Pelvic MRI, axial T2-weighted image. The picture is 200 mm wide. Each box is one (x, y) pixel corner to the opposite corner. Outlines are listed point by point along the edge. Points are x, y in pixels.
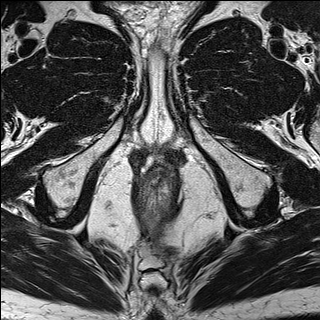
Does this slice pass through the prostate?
No. The slice lies below the apex of the gland.